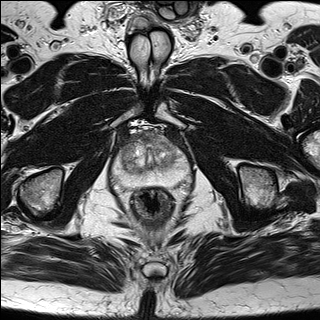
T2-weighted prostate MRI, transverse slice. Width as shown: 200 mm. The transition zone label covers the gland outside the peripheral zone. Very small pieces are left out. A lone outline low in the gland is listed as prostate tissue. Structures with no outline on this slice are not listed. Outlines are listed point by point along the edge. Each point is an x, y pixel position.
Position of the peripheral zone (PZ): outline 168,142 180,147 188,160 188,173 181,184 173,188 158,188 151,185 129,188 119,182 115,174 114,161 124,146 127,145 124,157 130,167 153,169 166,164 171,159 172,149. Transition zone: outline 147,133 161,135 171,144 172,160 154,170 129,168 123,158 128,142. The gland measures 46 mm transverse by 34 mm anteroposterior on this slice. About 45% of the gland's area here is transition zone. The peripheral zone is hyperintense to the transition zone.